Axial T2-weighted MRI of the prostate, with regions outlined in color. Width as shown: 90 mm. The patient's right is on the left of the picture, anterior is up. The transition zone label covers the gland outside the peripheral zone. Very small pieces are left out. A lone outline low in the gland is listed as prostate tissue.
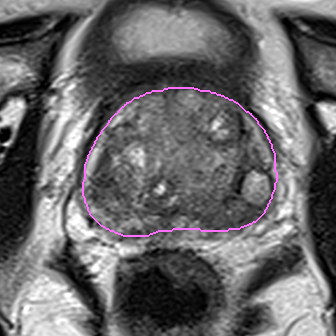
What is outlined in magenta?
The transition zone.